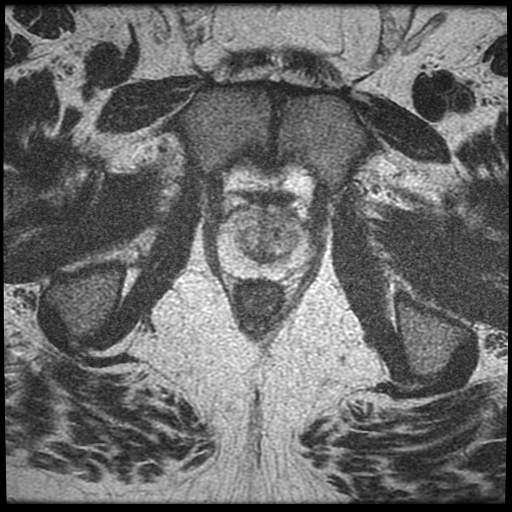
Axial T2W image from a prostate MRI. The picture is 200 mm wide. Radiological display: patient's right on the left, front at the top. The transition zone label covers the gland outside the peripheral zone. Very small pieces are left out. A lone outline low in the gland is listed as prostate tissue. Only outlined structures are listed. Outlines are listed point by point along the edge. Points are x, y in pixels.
The peripheral zone (PZ) is at outline 245,205 255,205 259,215 238,240 242,252 259,261 270,261 286,254 294,246 295,237 283,218 294,214 303,226 307,239 306,260 300,269 274,281 236,277 221,267 217,255 217,235 223,220. Transition zone (TZ): outline 265,203 293,213 284,221 292,230 296,244 275,261 252,261 242,253 237,239 256,219 256,207. The gland measures 35 mm transverse by 30 mm anteroposterior on this slice. The peripheral zone is hyperintense to the transition zone.